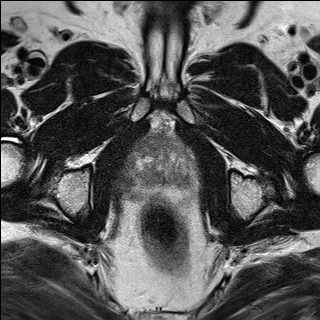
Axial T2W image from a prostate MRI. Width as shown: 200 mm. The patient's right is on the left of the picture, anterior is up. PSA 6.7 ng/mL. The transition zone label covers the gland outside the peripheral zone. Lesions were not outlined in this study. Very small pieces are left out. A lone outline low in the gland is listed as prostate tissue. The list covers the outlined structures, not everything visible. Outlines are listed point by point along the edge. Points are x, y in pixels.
This slice is at the apex. Position of the outlined prostate tissue: outline (151, 134) (176, 138) (189, 148) (195, 162) (195, 174) (189, 184) (146, 184) (131, 175) (127, 162) (134, 147).